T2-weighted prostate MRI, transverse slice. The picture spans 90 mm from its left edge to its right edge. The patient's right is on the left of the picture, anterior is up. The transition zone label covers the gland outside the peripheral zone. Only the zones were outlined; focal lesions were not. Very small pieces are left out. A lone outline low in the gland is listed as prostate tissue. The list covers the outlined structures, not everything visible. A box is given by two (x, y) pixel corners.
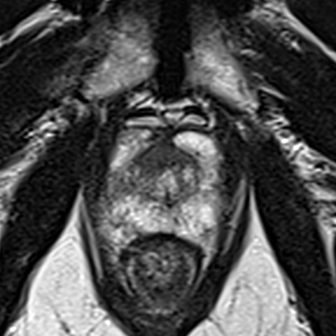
Level: apex. The peripheral zone is at box (110, 129)-(229, 234). Transition zone: box (131, 129)-(198, 204). On this slice the prostate is 32 mm wide and 28 mm front to back. About 30% of the gland's area here is transition zone. The peripheral zone has higher T2 signal than the transition zone.